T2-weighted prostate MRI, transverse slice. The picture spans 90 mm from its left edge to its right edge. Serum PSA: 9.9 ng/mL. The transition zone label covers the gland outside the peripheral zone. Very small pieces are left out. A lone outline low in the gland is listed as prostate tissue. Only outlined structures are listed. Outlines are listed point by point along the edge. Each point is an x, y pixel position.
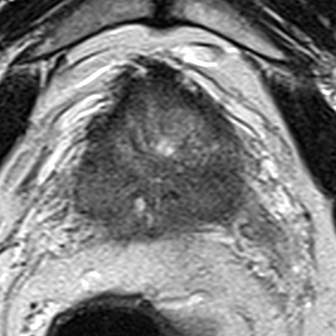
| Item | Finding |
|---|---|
| Level | base |
| Peripheral zone (PZ) | outline 222,126 241,159 241,199 227,218 161,233 111,233 81,208 76,181 105,131 133,173 149,183 171,183 205,165 |
| Transition zone | outline 146,74 178,81 223,124 206,166 172,184 132,174 105,130 130,82 |